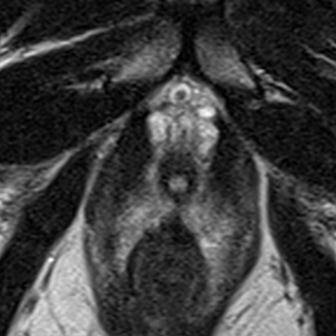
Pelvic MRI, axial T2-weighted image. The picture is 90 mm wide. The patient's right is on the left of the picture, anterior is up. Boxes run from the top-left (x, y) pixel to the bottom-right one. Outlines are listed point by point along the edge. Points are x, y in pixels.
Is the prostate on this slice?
No. The slice is inferior to the prostate apex.